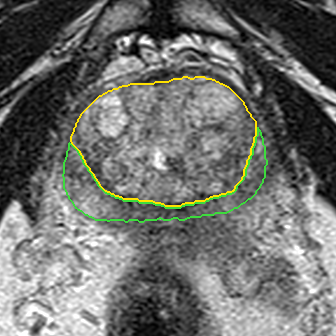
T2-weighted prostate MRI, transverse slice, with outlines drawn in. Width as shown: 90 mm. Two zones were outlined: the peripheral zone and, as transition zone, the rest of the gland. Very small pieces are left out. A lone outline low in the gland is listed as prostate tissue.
{"green": "peripheral zone", "yellow": "transition zone (TZ)"}